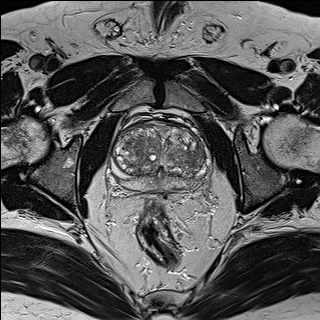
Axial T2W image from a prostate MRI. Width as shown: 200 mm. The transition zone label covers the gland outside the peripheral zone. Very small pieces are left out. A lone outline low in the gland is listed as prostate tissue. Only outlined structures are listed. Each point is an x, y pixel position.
- The slice passes through the prostate at the mid-gland.
- Position of the peripheral zone: (161, 182).
- Transition zone: (155, 147).
- On this slice the prostate is 59 mm wide and 44 mm front to back.
- The transition zone makes up about 75% of the gland's cross-section.